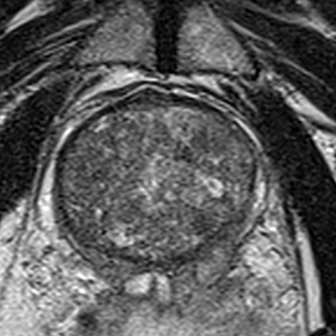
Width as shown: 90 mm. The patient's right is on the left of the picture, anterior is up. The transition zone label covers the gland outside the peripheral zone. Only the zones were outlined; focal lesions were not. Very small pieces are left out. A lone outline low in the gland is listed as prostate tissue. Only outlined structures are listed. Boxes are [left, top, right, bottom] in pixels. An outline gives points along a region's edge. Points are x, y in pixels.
Findings: Axial T2W image from a prostate MRI. The slice passes through the prostate at the mid-gland. The peripheral zone (PZ) is at outline 254,156 260,158 265,170 263,206 244,237 201,270 169,275 116,272 86,256 72,237 72,231 91,246 122,258 184,256 219,237 235,222 254,182. The transition zone (TZ) is at box [65, 104, 254, 258]. About 85% of the gland's area here is transition zone.